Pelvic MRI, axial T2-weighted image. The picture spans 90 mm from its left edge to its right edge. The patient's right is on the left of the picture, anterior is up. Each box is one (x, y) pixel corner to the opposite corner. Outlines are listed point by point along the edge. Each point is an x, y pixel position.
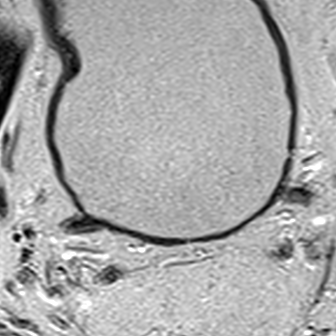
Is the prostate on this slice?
This slice does not pass through the prostate. The slice is superior to the prostate base.